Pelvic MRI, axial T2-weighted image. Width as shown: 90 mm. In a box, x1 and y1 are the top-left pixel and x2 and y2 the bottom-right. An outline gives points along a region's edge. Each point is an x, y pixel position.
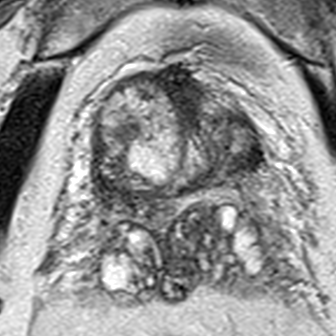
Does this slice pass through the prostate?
Yes.
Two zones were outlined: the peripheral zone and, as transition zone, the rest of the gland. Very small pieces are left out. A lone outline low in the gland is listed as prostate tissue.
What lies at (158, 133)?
The transition zone.
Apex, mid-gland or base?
Base.